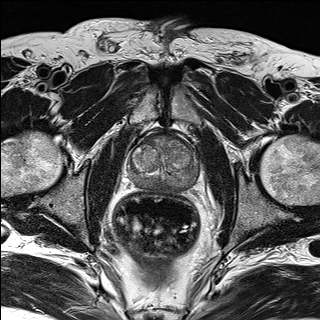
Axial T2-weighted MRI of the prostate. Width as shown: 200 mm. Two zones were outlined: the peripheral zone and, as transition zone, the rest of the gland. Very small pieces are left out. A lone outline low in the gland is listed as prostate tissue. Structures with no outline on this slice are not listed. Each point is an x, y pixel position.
Findings: The slice passes through the prostate at the mid-gland. Peripheral zone (PZ): (158, 179). Transition zone (TZ): (170, 154). The transition zone makes up about 60% of the gland's cross-section.